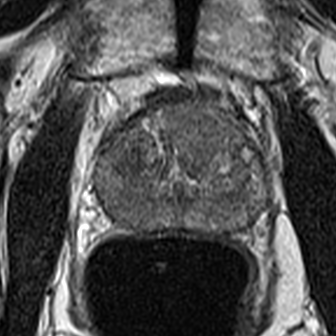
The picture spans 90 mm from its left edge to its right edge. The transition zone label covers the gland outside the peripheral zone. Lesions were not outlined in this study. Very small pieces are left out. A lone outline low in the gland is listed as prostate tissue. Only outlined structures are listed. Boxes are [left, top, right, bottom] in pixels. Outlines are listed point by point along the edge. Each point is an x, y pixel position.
Findings: Axial T2W image from a prostate MRI. This slice is at the mid-gland. The peripheral zone (PZ) is at outline 260,152 268,167 268,205 249,224 223,234 142,231 114,217 100,203 95,186 101,155 122,180 148,196 210,199 241,185. Transition zone: box [102, 99, 260, 201]. On this slice the prostate is 47 mm wide and 36 mm front to back.